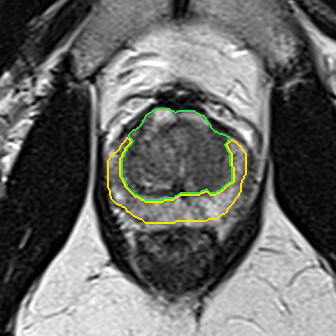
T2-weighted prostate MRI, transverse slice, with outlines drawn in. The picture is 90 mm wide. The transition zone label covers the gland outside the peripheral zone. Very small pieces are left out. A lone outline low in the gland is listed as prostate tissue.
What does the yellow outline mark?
The peripheral zone (PZ).
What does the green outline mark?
The transition zone.
Level: mid-gland. The transition zone makes up about 65% of the gland's cross-section. The peripheral zone has higher T2 signal than the transition zone.